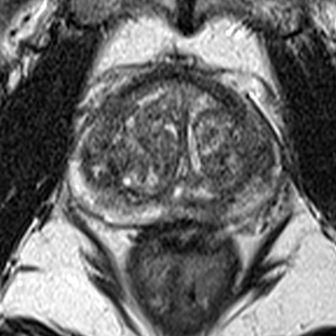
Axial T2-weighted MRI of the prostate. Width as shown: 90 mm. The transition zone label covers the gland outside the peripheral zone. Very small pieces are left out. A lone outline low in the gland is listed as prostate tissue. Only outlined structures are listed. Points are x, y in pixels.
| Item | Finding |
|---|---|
| Level | mid-gland |
| Peripheral zone (PZ) | (114, 206) |
| Transition zone (TZ) | (181, 143) |
| Transition zone share | about 70% of the gland's area |